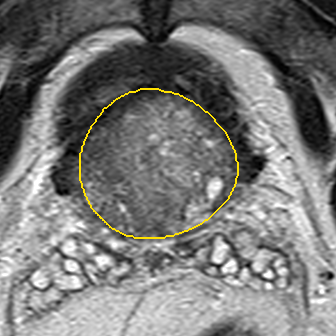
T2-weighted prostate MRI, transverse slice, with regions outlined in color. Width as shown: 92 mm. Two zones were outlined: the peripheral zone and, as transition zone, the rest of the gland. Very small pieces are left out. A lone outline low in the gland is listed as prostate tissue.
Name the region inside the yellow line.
The transition zone.